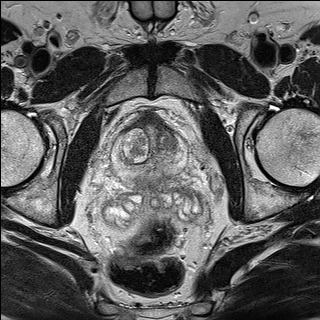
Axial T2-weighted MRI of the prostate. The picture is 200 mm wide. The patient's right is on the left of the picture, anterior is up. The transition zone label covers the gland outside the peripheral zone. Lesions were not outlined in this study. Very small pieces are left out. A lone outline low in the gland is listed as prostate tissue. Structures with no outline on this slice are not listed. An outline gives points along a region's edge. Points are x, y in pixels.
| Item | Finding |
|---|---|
| Peripheral zone | outline (123, 133) (120, 142) (119, 156) (126, 163) (133, 166) (144, 165) (163, 156) (178, 154) (180, 151) (180, 142) (175, 133) (184, 140) (188, 151) (187, 161) (183, 170) (178, 174) (152, 183) (139, 184) (123, 179) (115, 172) (112, 166) (112, 149) (117, 138) |
| Transition zone (TZ) | outline (138, 125) (174, 132) (180, 141) (179, 154) (140, 166) (125, 163) (119, 157) (121, 137) (124, 131) |
| Gland size | 48 x 37 mm (transverse x anteroposterior) |